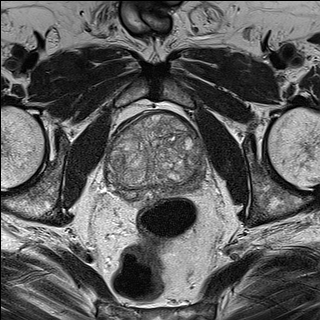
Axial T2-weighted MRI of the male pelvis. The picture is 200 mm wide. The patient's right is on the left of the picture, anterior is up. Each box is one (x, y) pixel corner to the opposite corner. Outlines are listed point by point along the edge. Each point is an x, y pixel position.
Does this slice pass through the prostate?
Yes.
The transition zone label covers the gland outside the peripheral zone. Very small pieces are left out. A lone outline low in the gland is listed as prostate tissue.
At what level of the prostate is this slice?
Mid-gland.
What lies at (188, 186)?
The peripheral zone.
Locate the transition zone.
(158, 149).